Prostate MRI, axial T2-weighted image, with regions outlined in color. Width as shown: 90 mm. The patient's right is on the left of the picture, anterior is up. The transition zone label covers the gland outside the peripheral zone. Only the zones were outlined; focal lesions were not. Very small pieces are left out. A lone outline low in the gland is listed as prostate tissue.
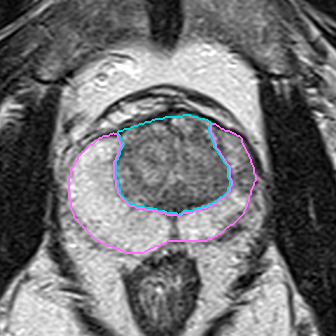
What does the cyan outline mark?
The transition zone.
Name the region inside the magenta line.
The peripheral zone.
About 45% of the gland's area here is transition zone. The peripheral zone has higher T2 signal than the transition zone.